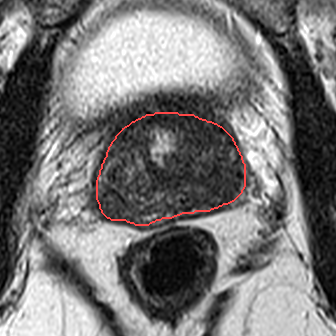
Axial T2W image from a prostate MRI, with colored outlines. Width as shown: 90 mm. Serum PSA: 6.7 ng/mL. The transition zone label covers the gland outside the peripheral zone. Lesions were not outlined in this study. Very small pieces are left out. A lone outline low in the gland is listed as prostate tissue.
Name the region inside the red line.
The transition zone (TZ).
The slice passes through the prostate at the base.